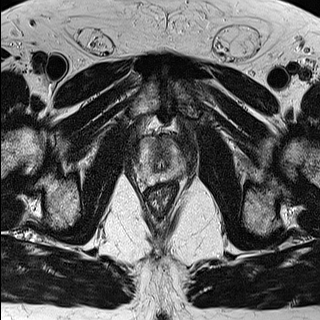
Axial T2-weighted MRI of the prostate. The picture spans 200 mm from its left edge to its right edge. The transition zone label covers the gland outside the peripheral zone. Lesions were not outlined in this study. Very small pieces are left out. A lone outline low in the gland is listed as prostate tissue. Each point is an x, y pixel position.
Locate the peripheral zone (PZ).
(146, 144).
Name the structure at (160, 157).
The transition zone (TZ).